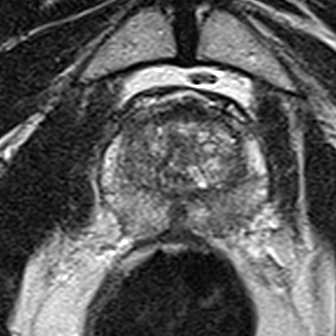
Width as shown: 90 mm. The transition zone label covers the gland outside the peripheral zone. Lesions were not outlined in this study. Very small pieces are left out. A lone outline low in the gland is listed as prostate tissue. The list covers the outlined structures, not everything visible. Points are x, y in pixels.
- Axial T2-weighted MRI of the prostate.
- Level: mid-gland.
- Position of the peripheral zone (PZ): (147, 213).
- Position of the transition zone (TZ): (179, 152).
- The gland measures 44 mm transverse by 36 mm anteroposterior on this slice.
- About 60% of the gland's area here is transition zone.